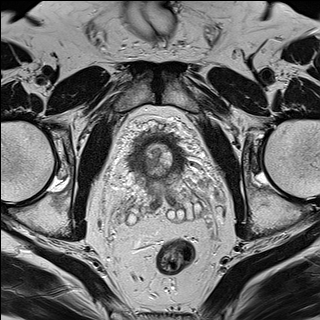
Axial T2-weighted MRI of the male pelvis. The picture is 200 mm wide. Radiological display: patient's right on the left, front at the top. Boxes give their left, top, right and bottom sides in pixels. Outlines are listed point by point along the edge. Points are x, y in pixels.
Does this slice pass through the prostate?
Yes.
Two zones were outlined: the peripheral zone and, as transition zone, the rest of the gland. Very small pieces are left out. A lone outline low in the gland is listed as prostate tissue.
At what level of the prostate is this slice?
Base.
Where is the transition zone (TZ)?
Outline (155, 140) (166, 144) (175, 157) (170, 171) (163, 177) (148, 174) (141, 164) (145, 145).